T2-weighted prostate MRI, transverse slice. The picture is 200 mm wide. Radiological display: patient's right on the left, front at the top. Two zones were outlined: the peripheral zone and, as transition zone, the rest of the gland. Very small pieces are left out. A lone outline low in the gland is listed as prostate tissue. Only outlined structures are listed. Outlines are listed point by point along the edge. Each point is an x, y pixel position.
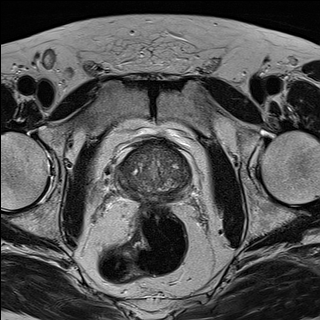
This slice is at the mid-gland. Position of the peripheral zone (PZ): outline 122,164 122,172 125,180 138,193 153,195 162,195 170,193 179,189 186,182 190,176 191,184 190,194 187,198 184,199 157,203 138,202 127,197 124,197 119,193 115,180 116,169. The transition zone (TZ) is at outline 146,143 169,146 186,160 191,176 180,190 153,196 137,194 127,185 121,163. On this slice the prostate is 48 mm wide and 37 mm front to back. The transition zone makes up about 75% of the gland's cross-section.